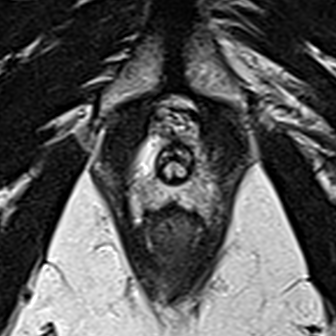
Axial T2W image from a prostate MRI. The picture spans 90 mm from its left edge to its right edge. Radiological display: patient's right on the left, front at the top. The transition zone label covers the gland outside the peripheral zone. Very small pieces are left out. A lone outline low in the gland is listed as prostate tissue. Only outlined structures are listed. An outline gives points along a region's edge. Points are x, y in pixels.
This slice is at the apex. Peripheral zone: outline 166,135 192,138 204,146 218,178 218,188 208,203 197,208 176,203 148,205 136,195 132,184 136,150 146,140.